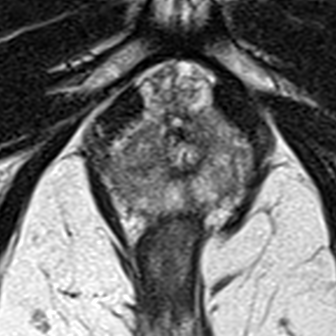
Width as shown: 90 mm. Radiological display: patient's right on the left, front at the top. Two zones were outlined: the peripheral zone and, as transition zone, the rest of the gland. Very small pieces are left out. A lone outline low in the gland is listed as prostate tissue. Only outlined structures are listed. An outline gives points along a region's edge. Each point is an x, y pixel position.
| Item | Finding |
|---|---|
| Study | Prostate MRI, axial T2-weighted image |
| Level | apex |
| Peripheral zone (PZ) | outline 230,130 241,148 239,175 224,197 204,208 187,213 154,211 130,199 118,185 113,170 116,143 135,164 161,178 193,180 222,156 |
| Transition zone (TZ) | outline 186,110 208,110 227,123 225,152 199,178 160,178 134,164 118,142 118,134 142,115 |